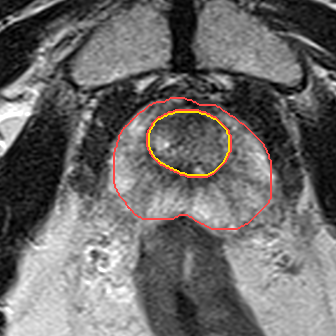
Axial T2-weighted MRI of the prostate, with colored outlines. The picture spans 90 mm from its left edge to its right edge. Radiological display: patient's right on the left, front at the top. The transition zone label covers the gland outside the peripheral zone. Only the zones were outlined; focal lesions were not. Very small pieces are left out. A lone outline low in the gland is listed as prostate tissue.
{"red": "peripheral zone (PZ)", "yellow": "transition zone"}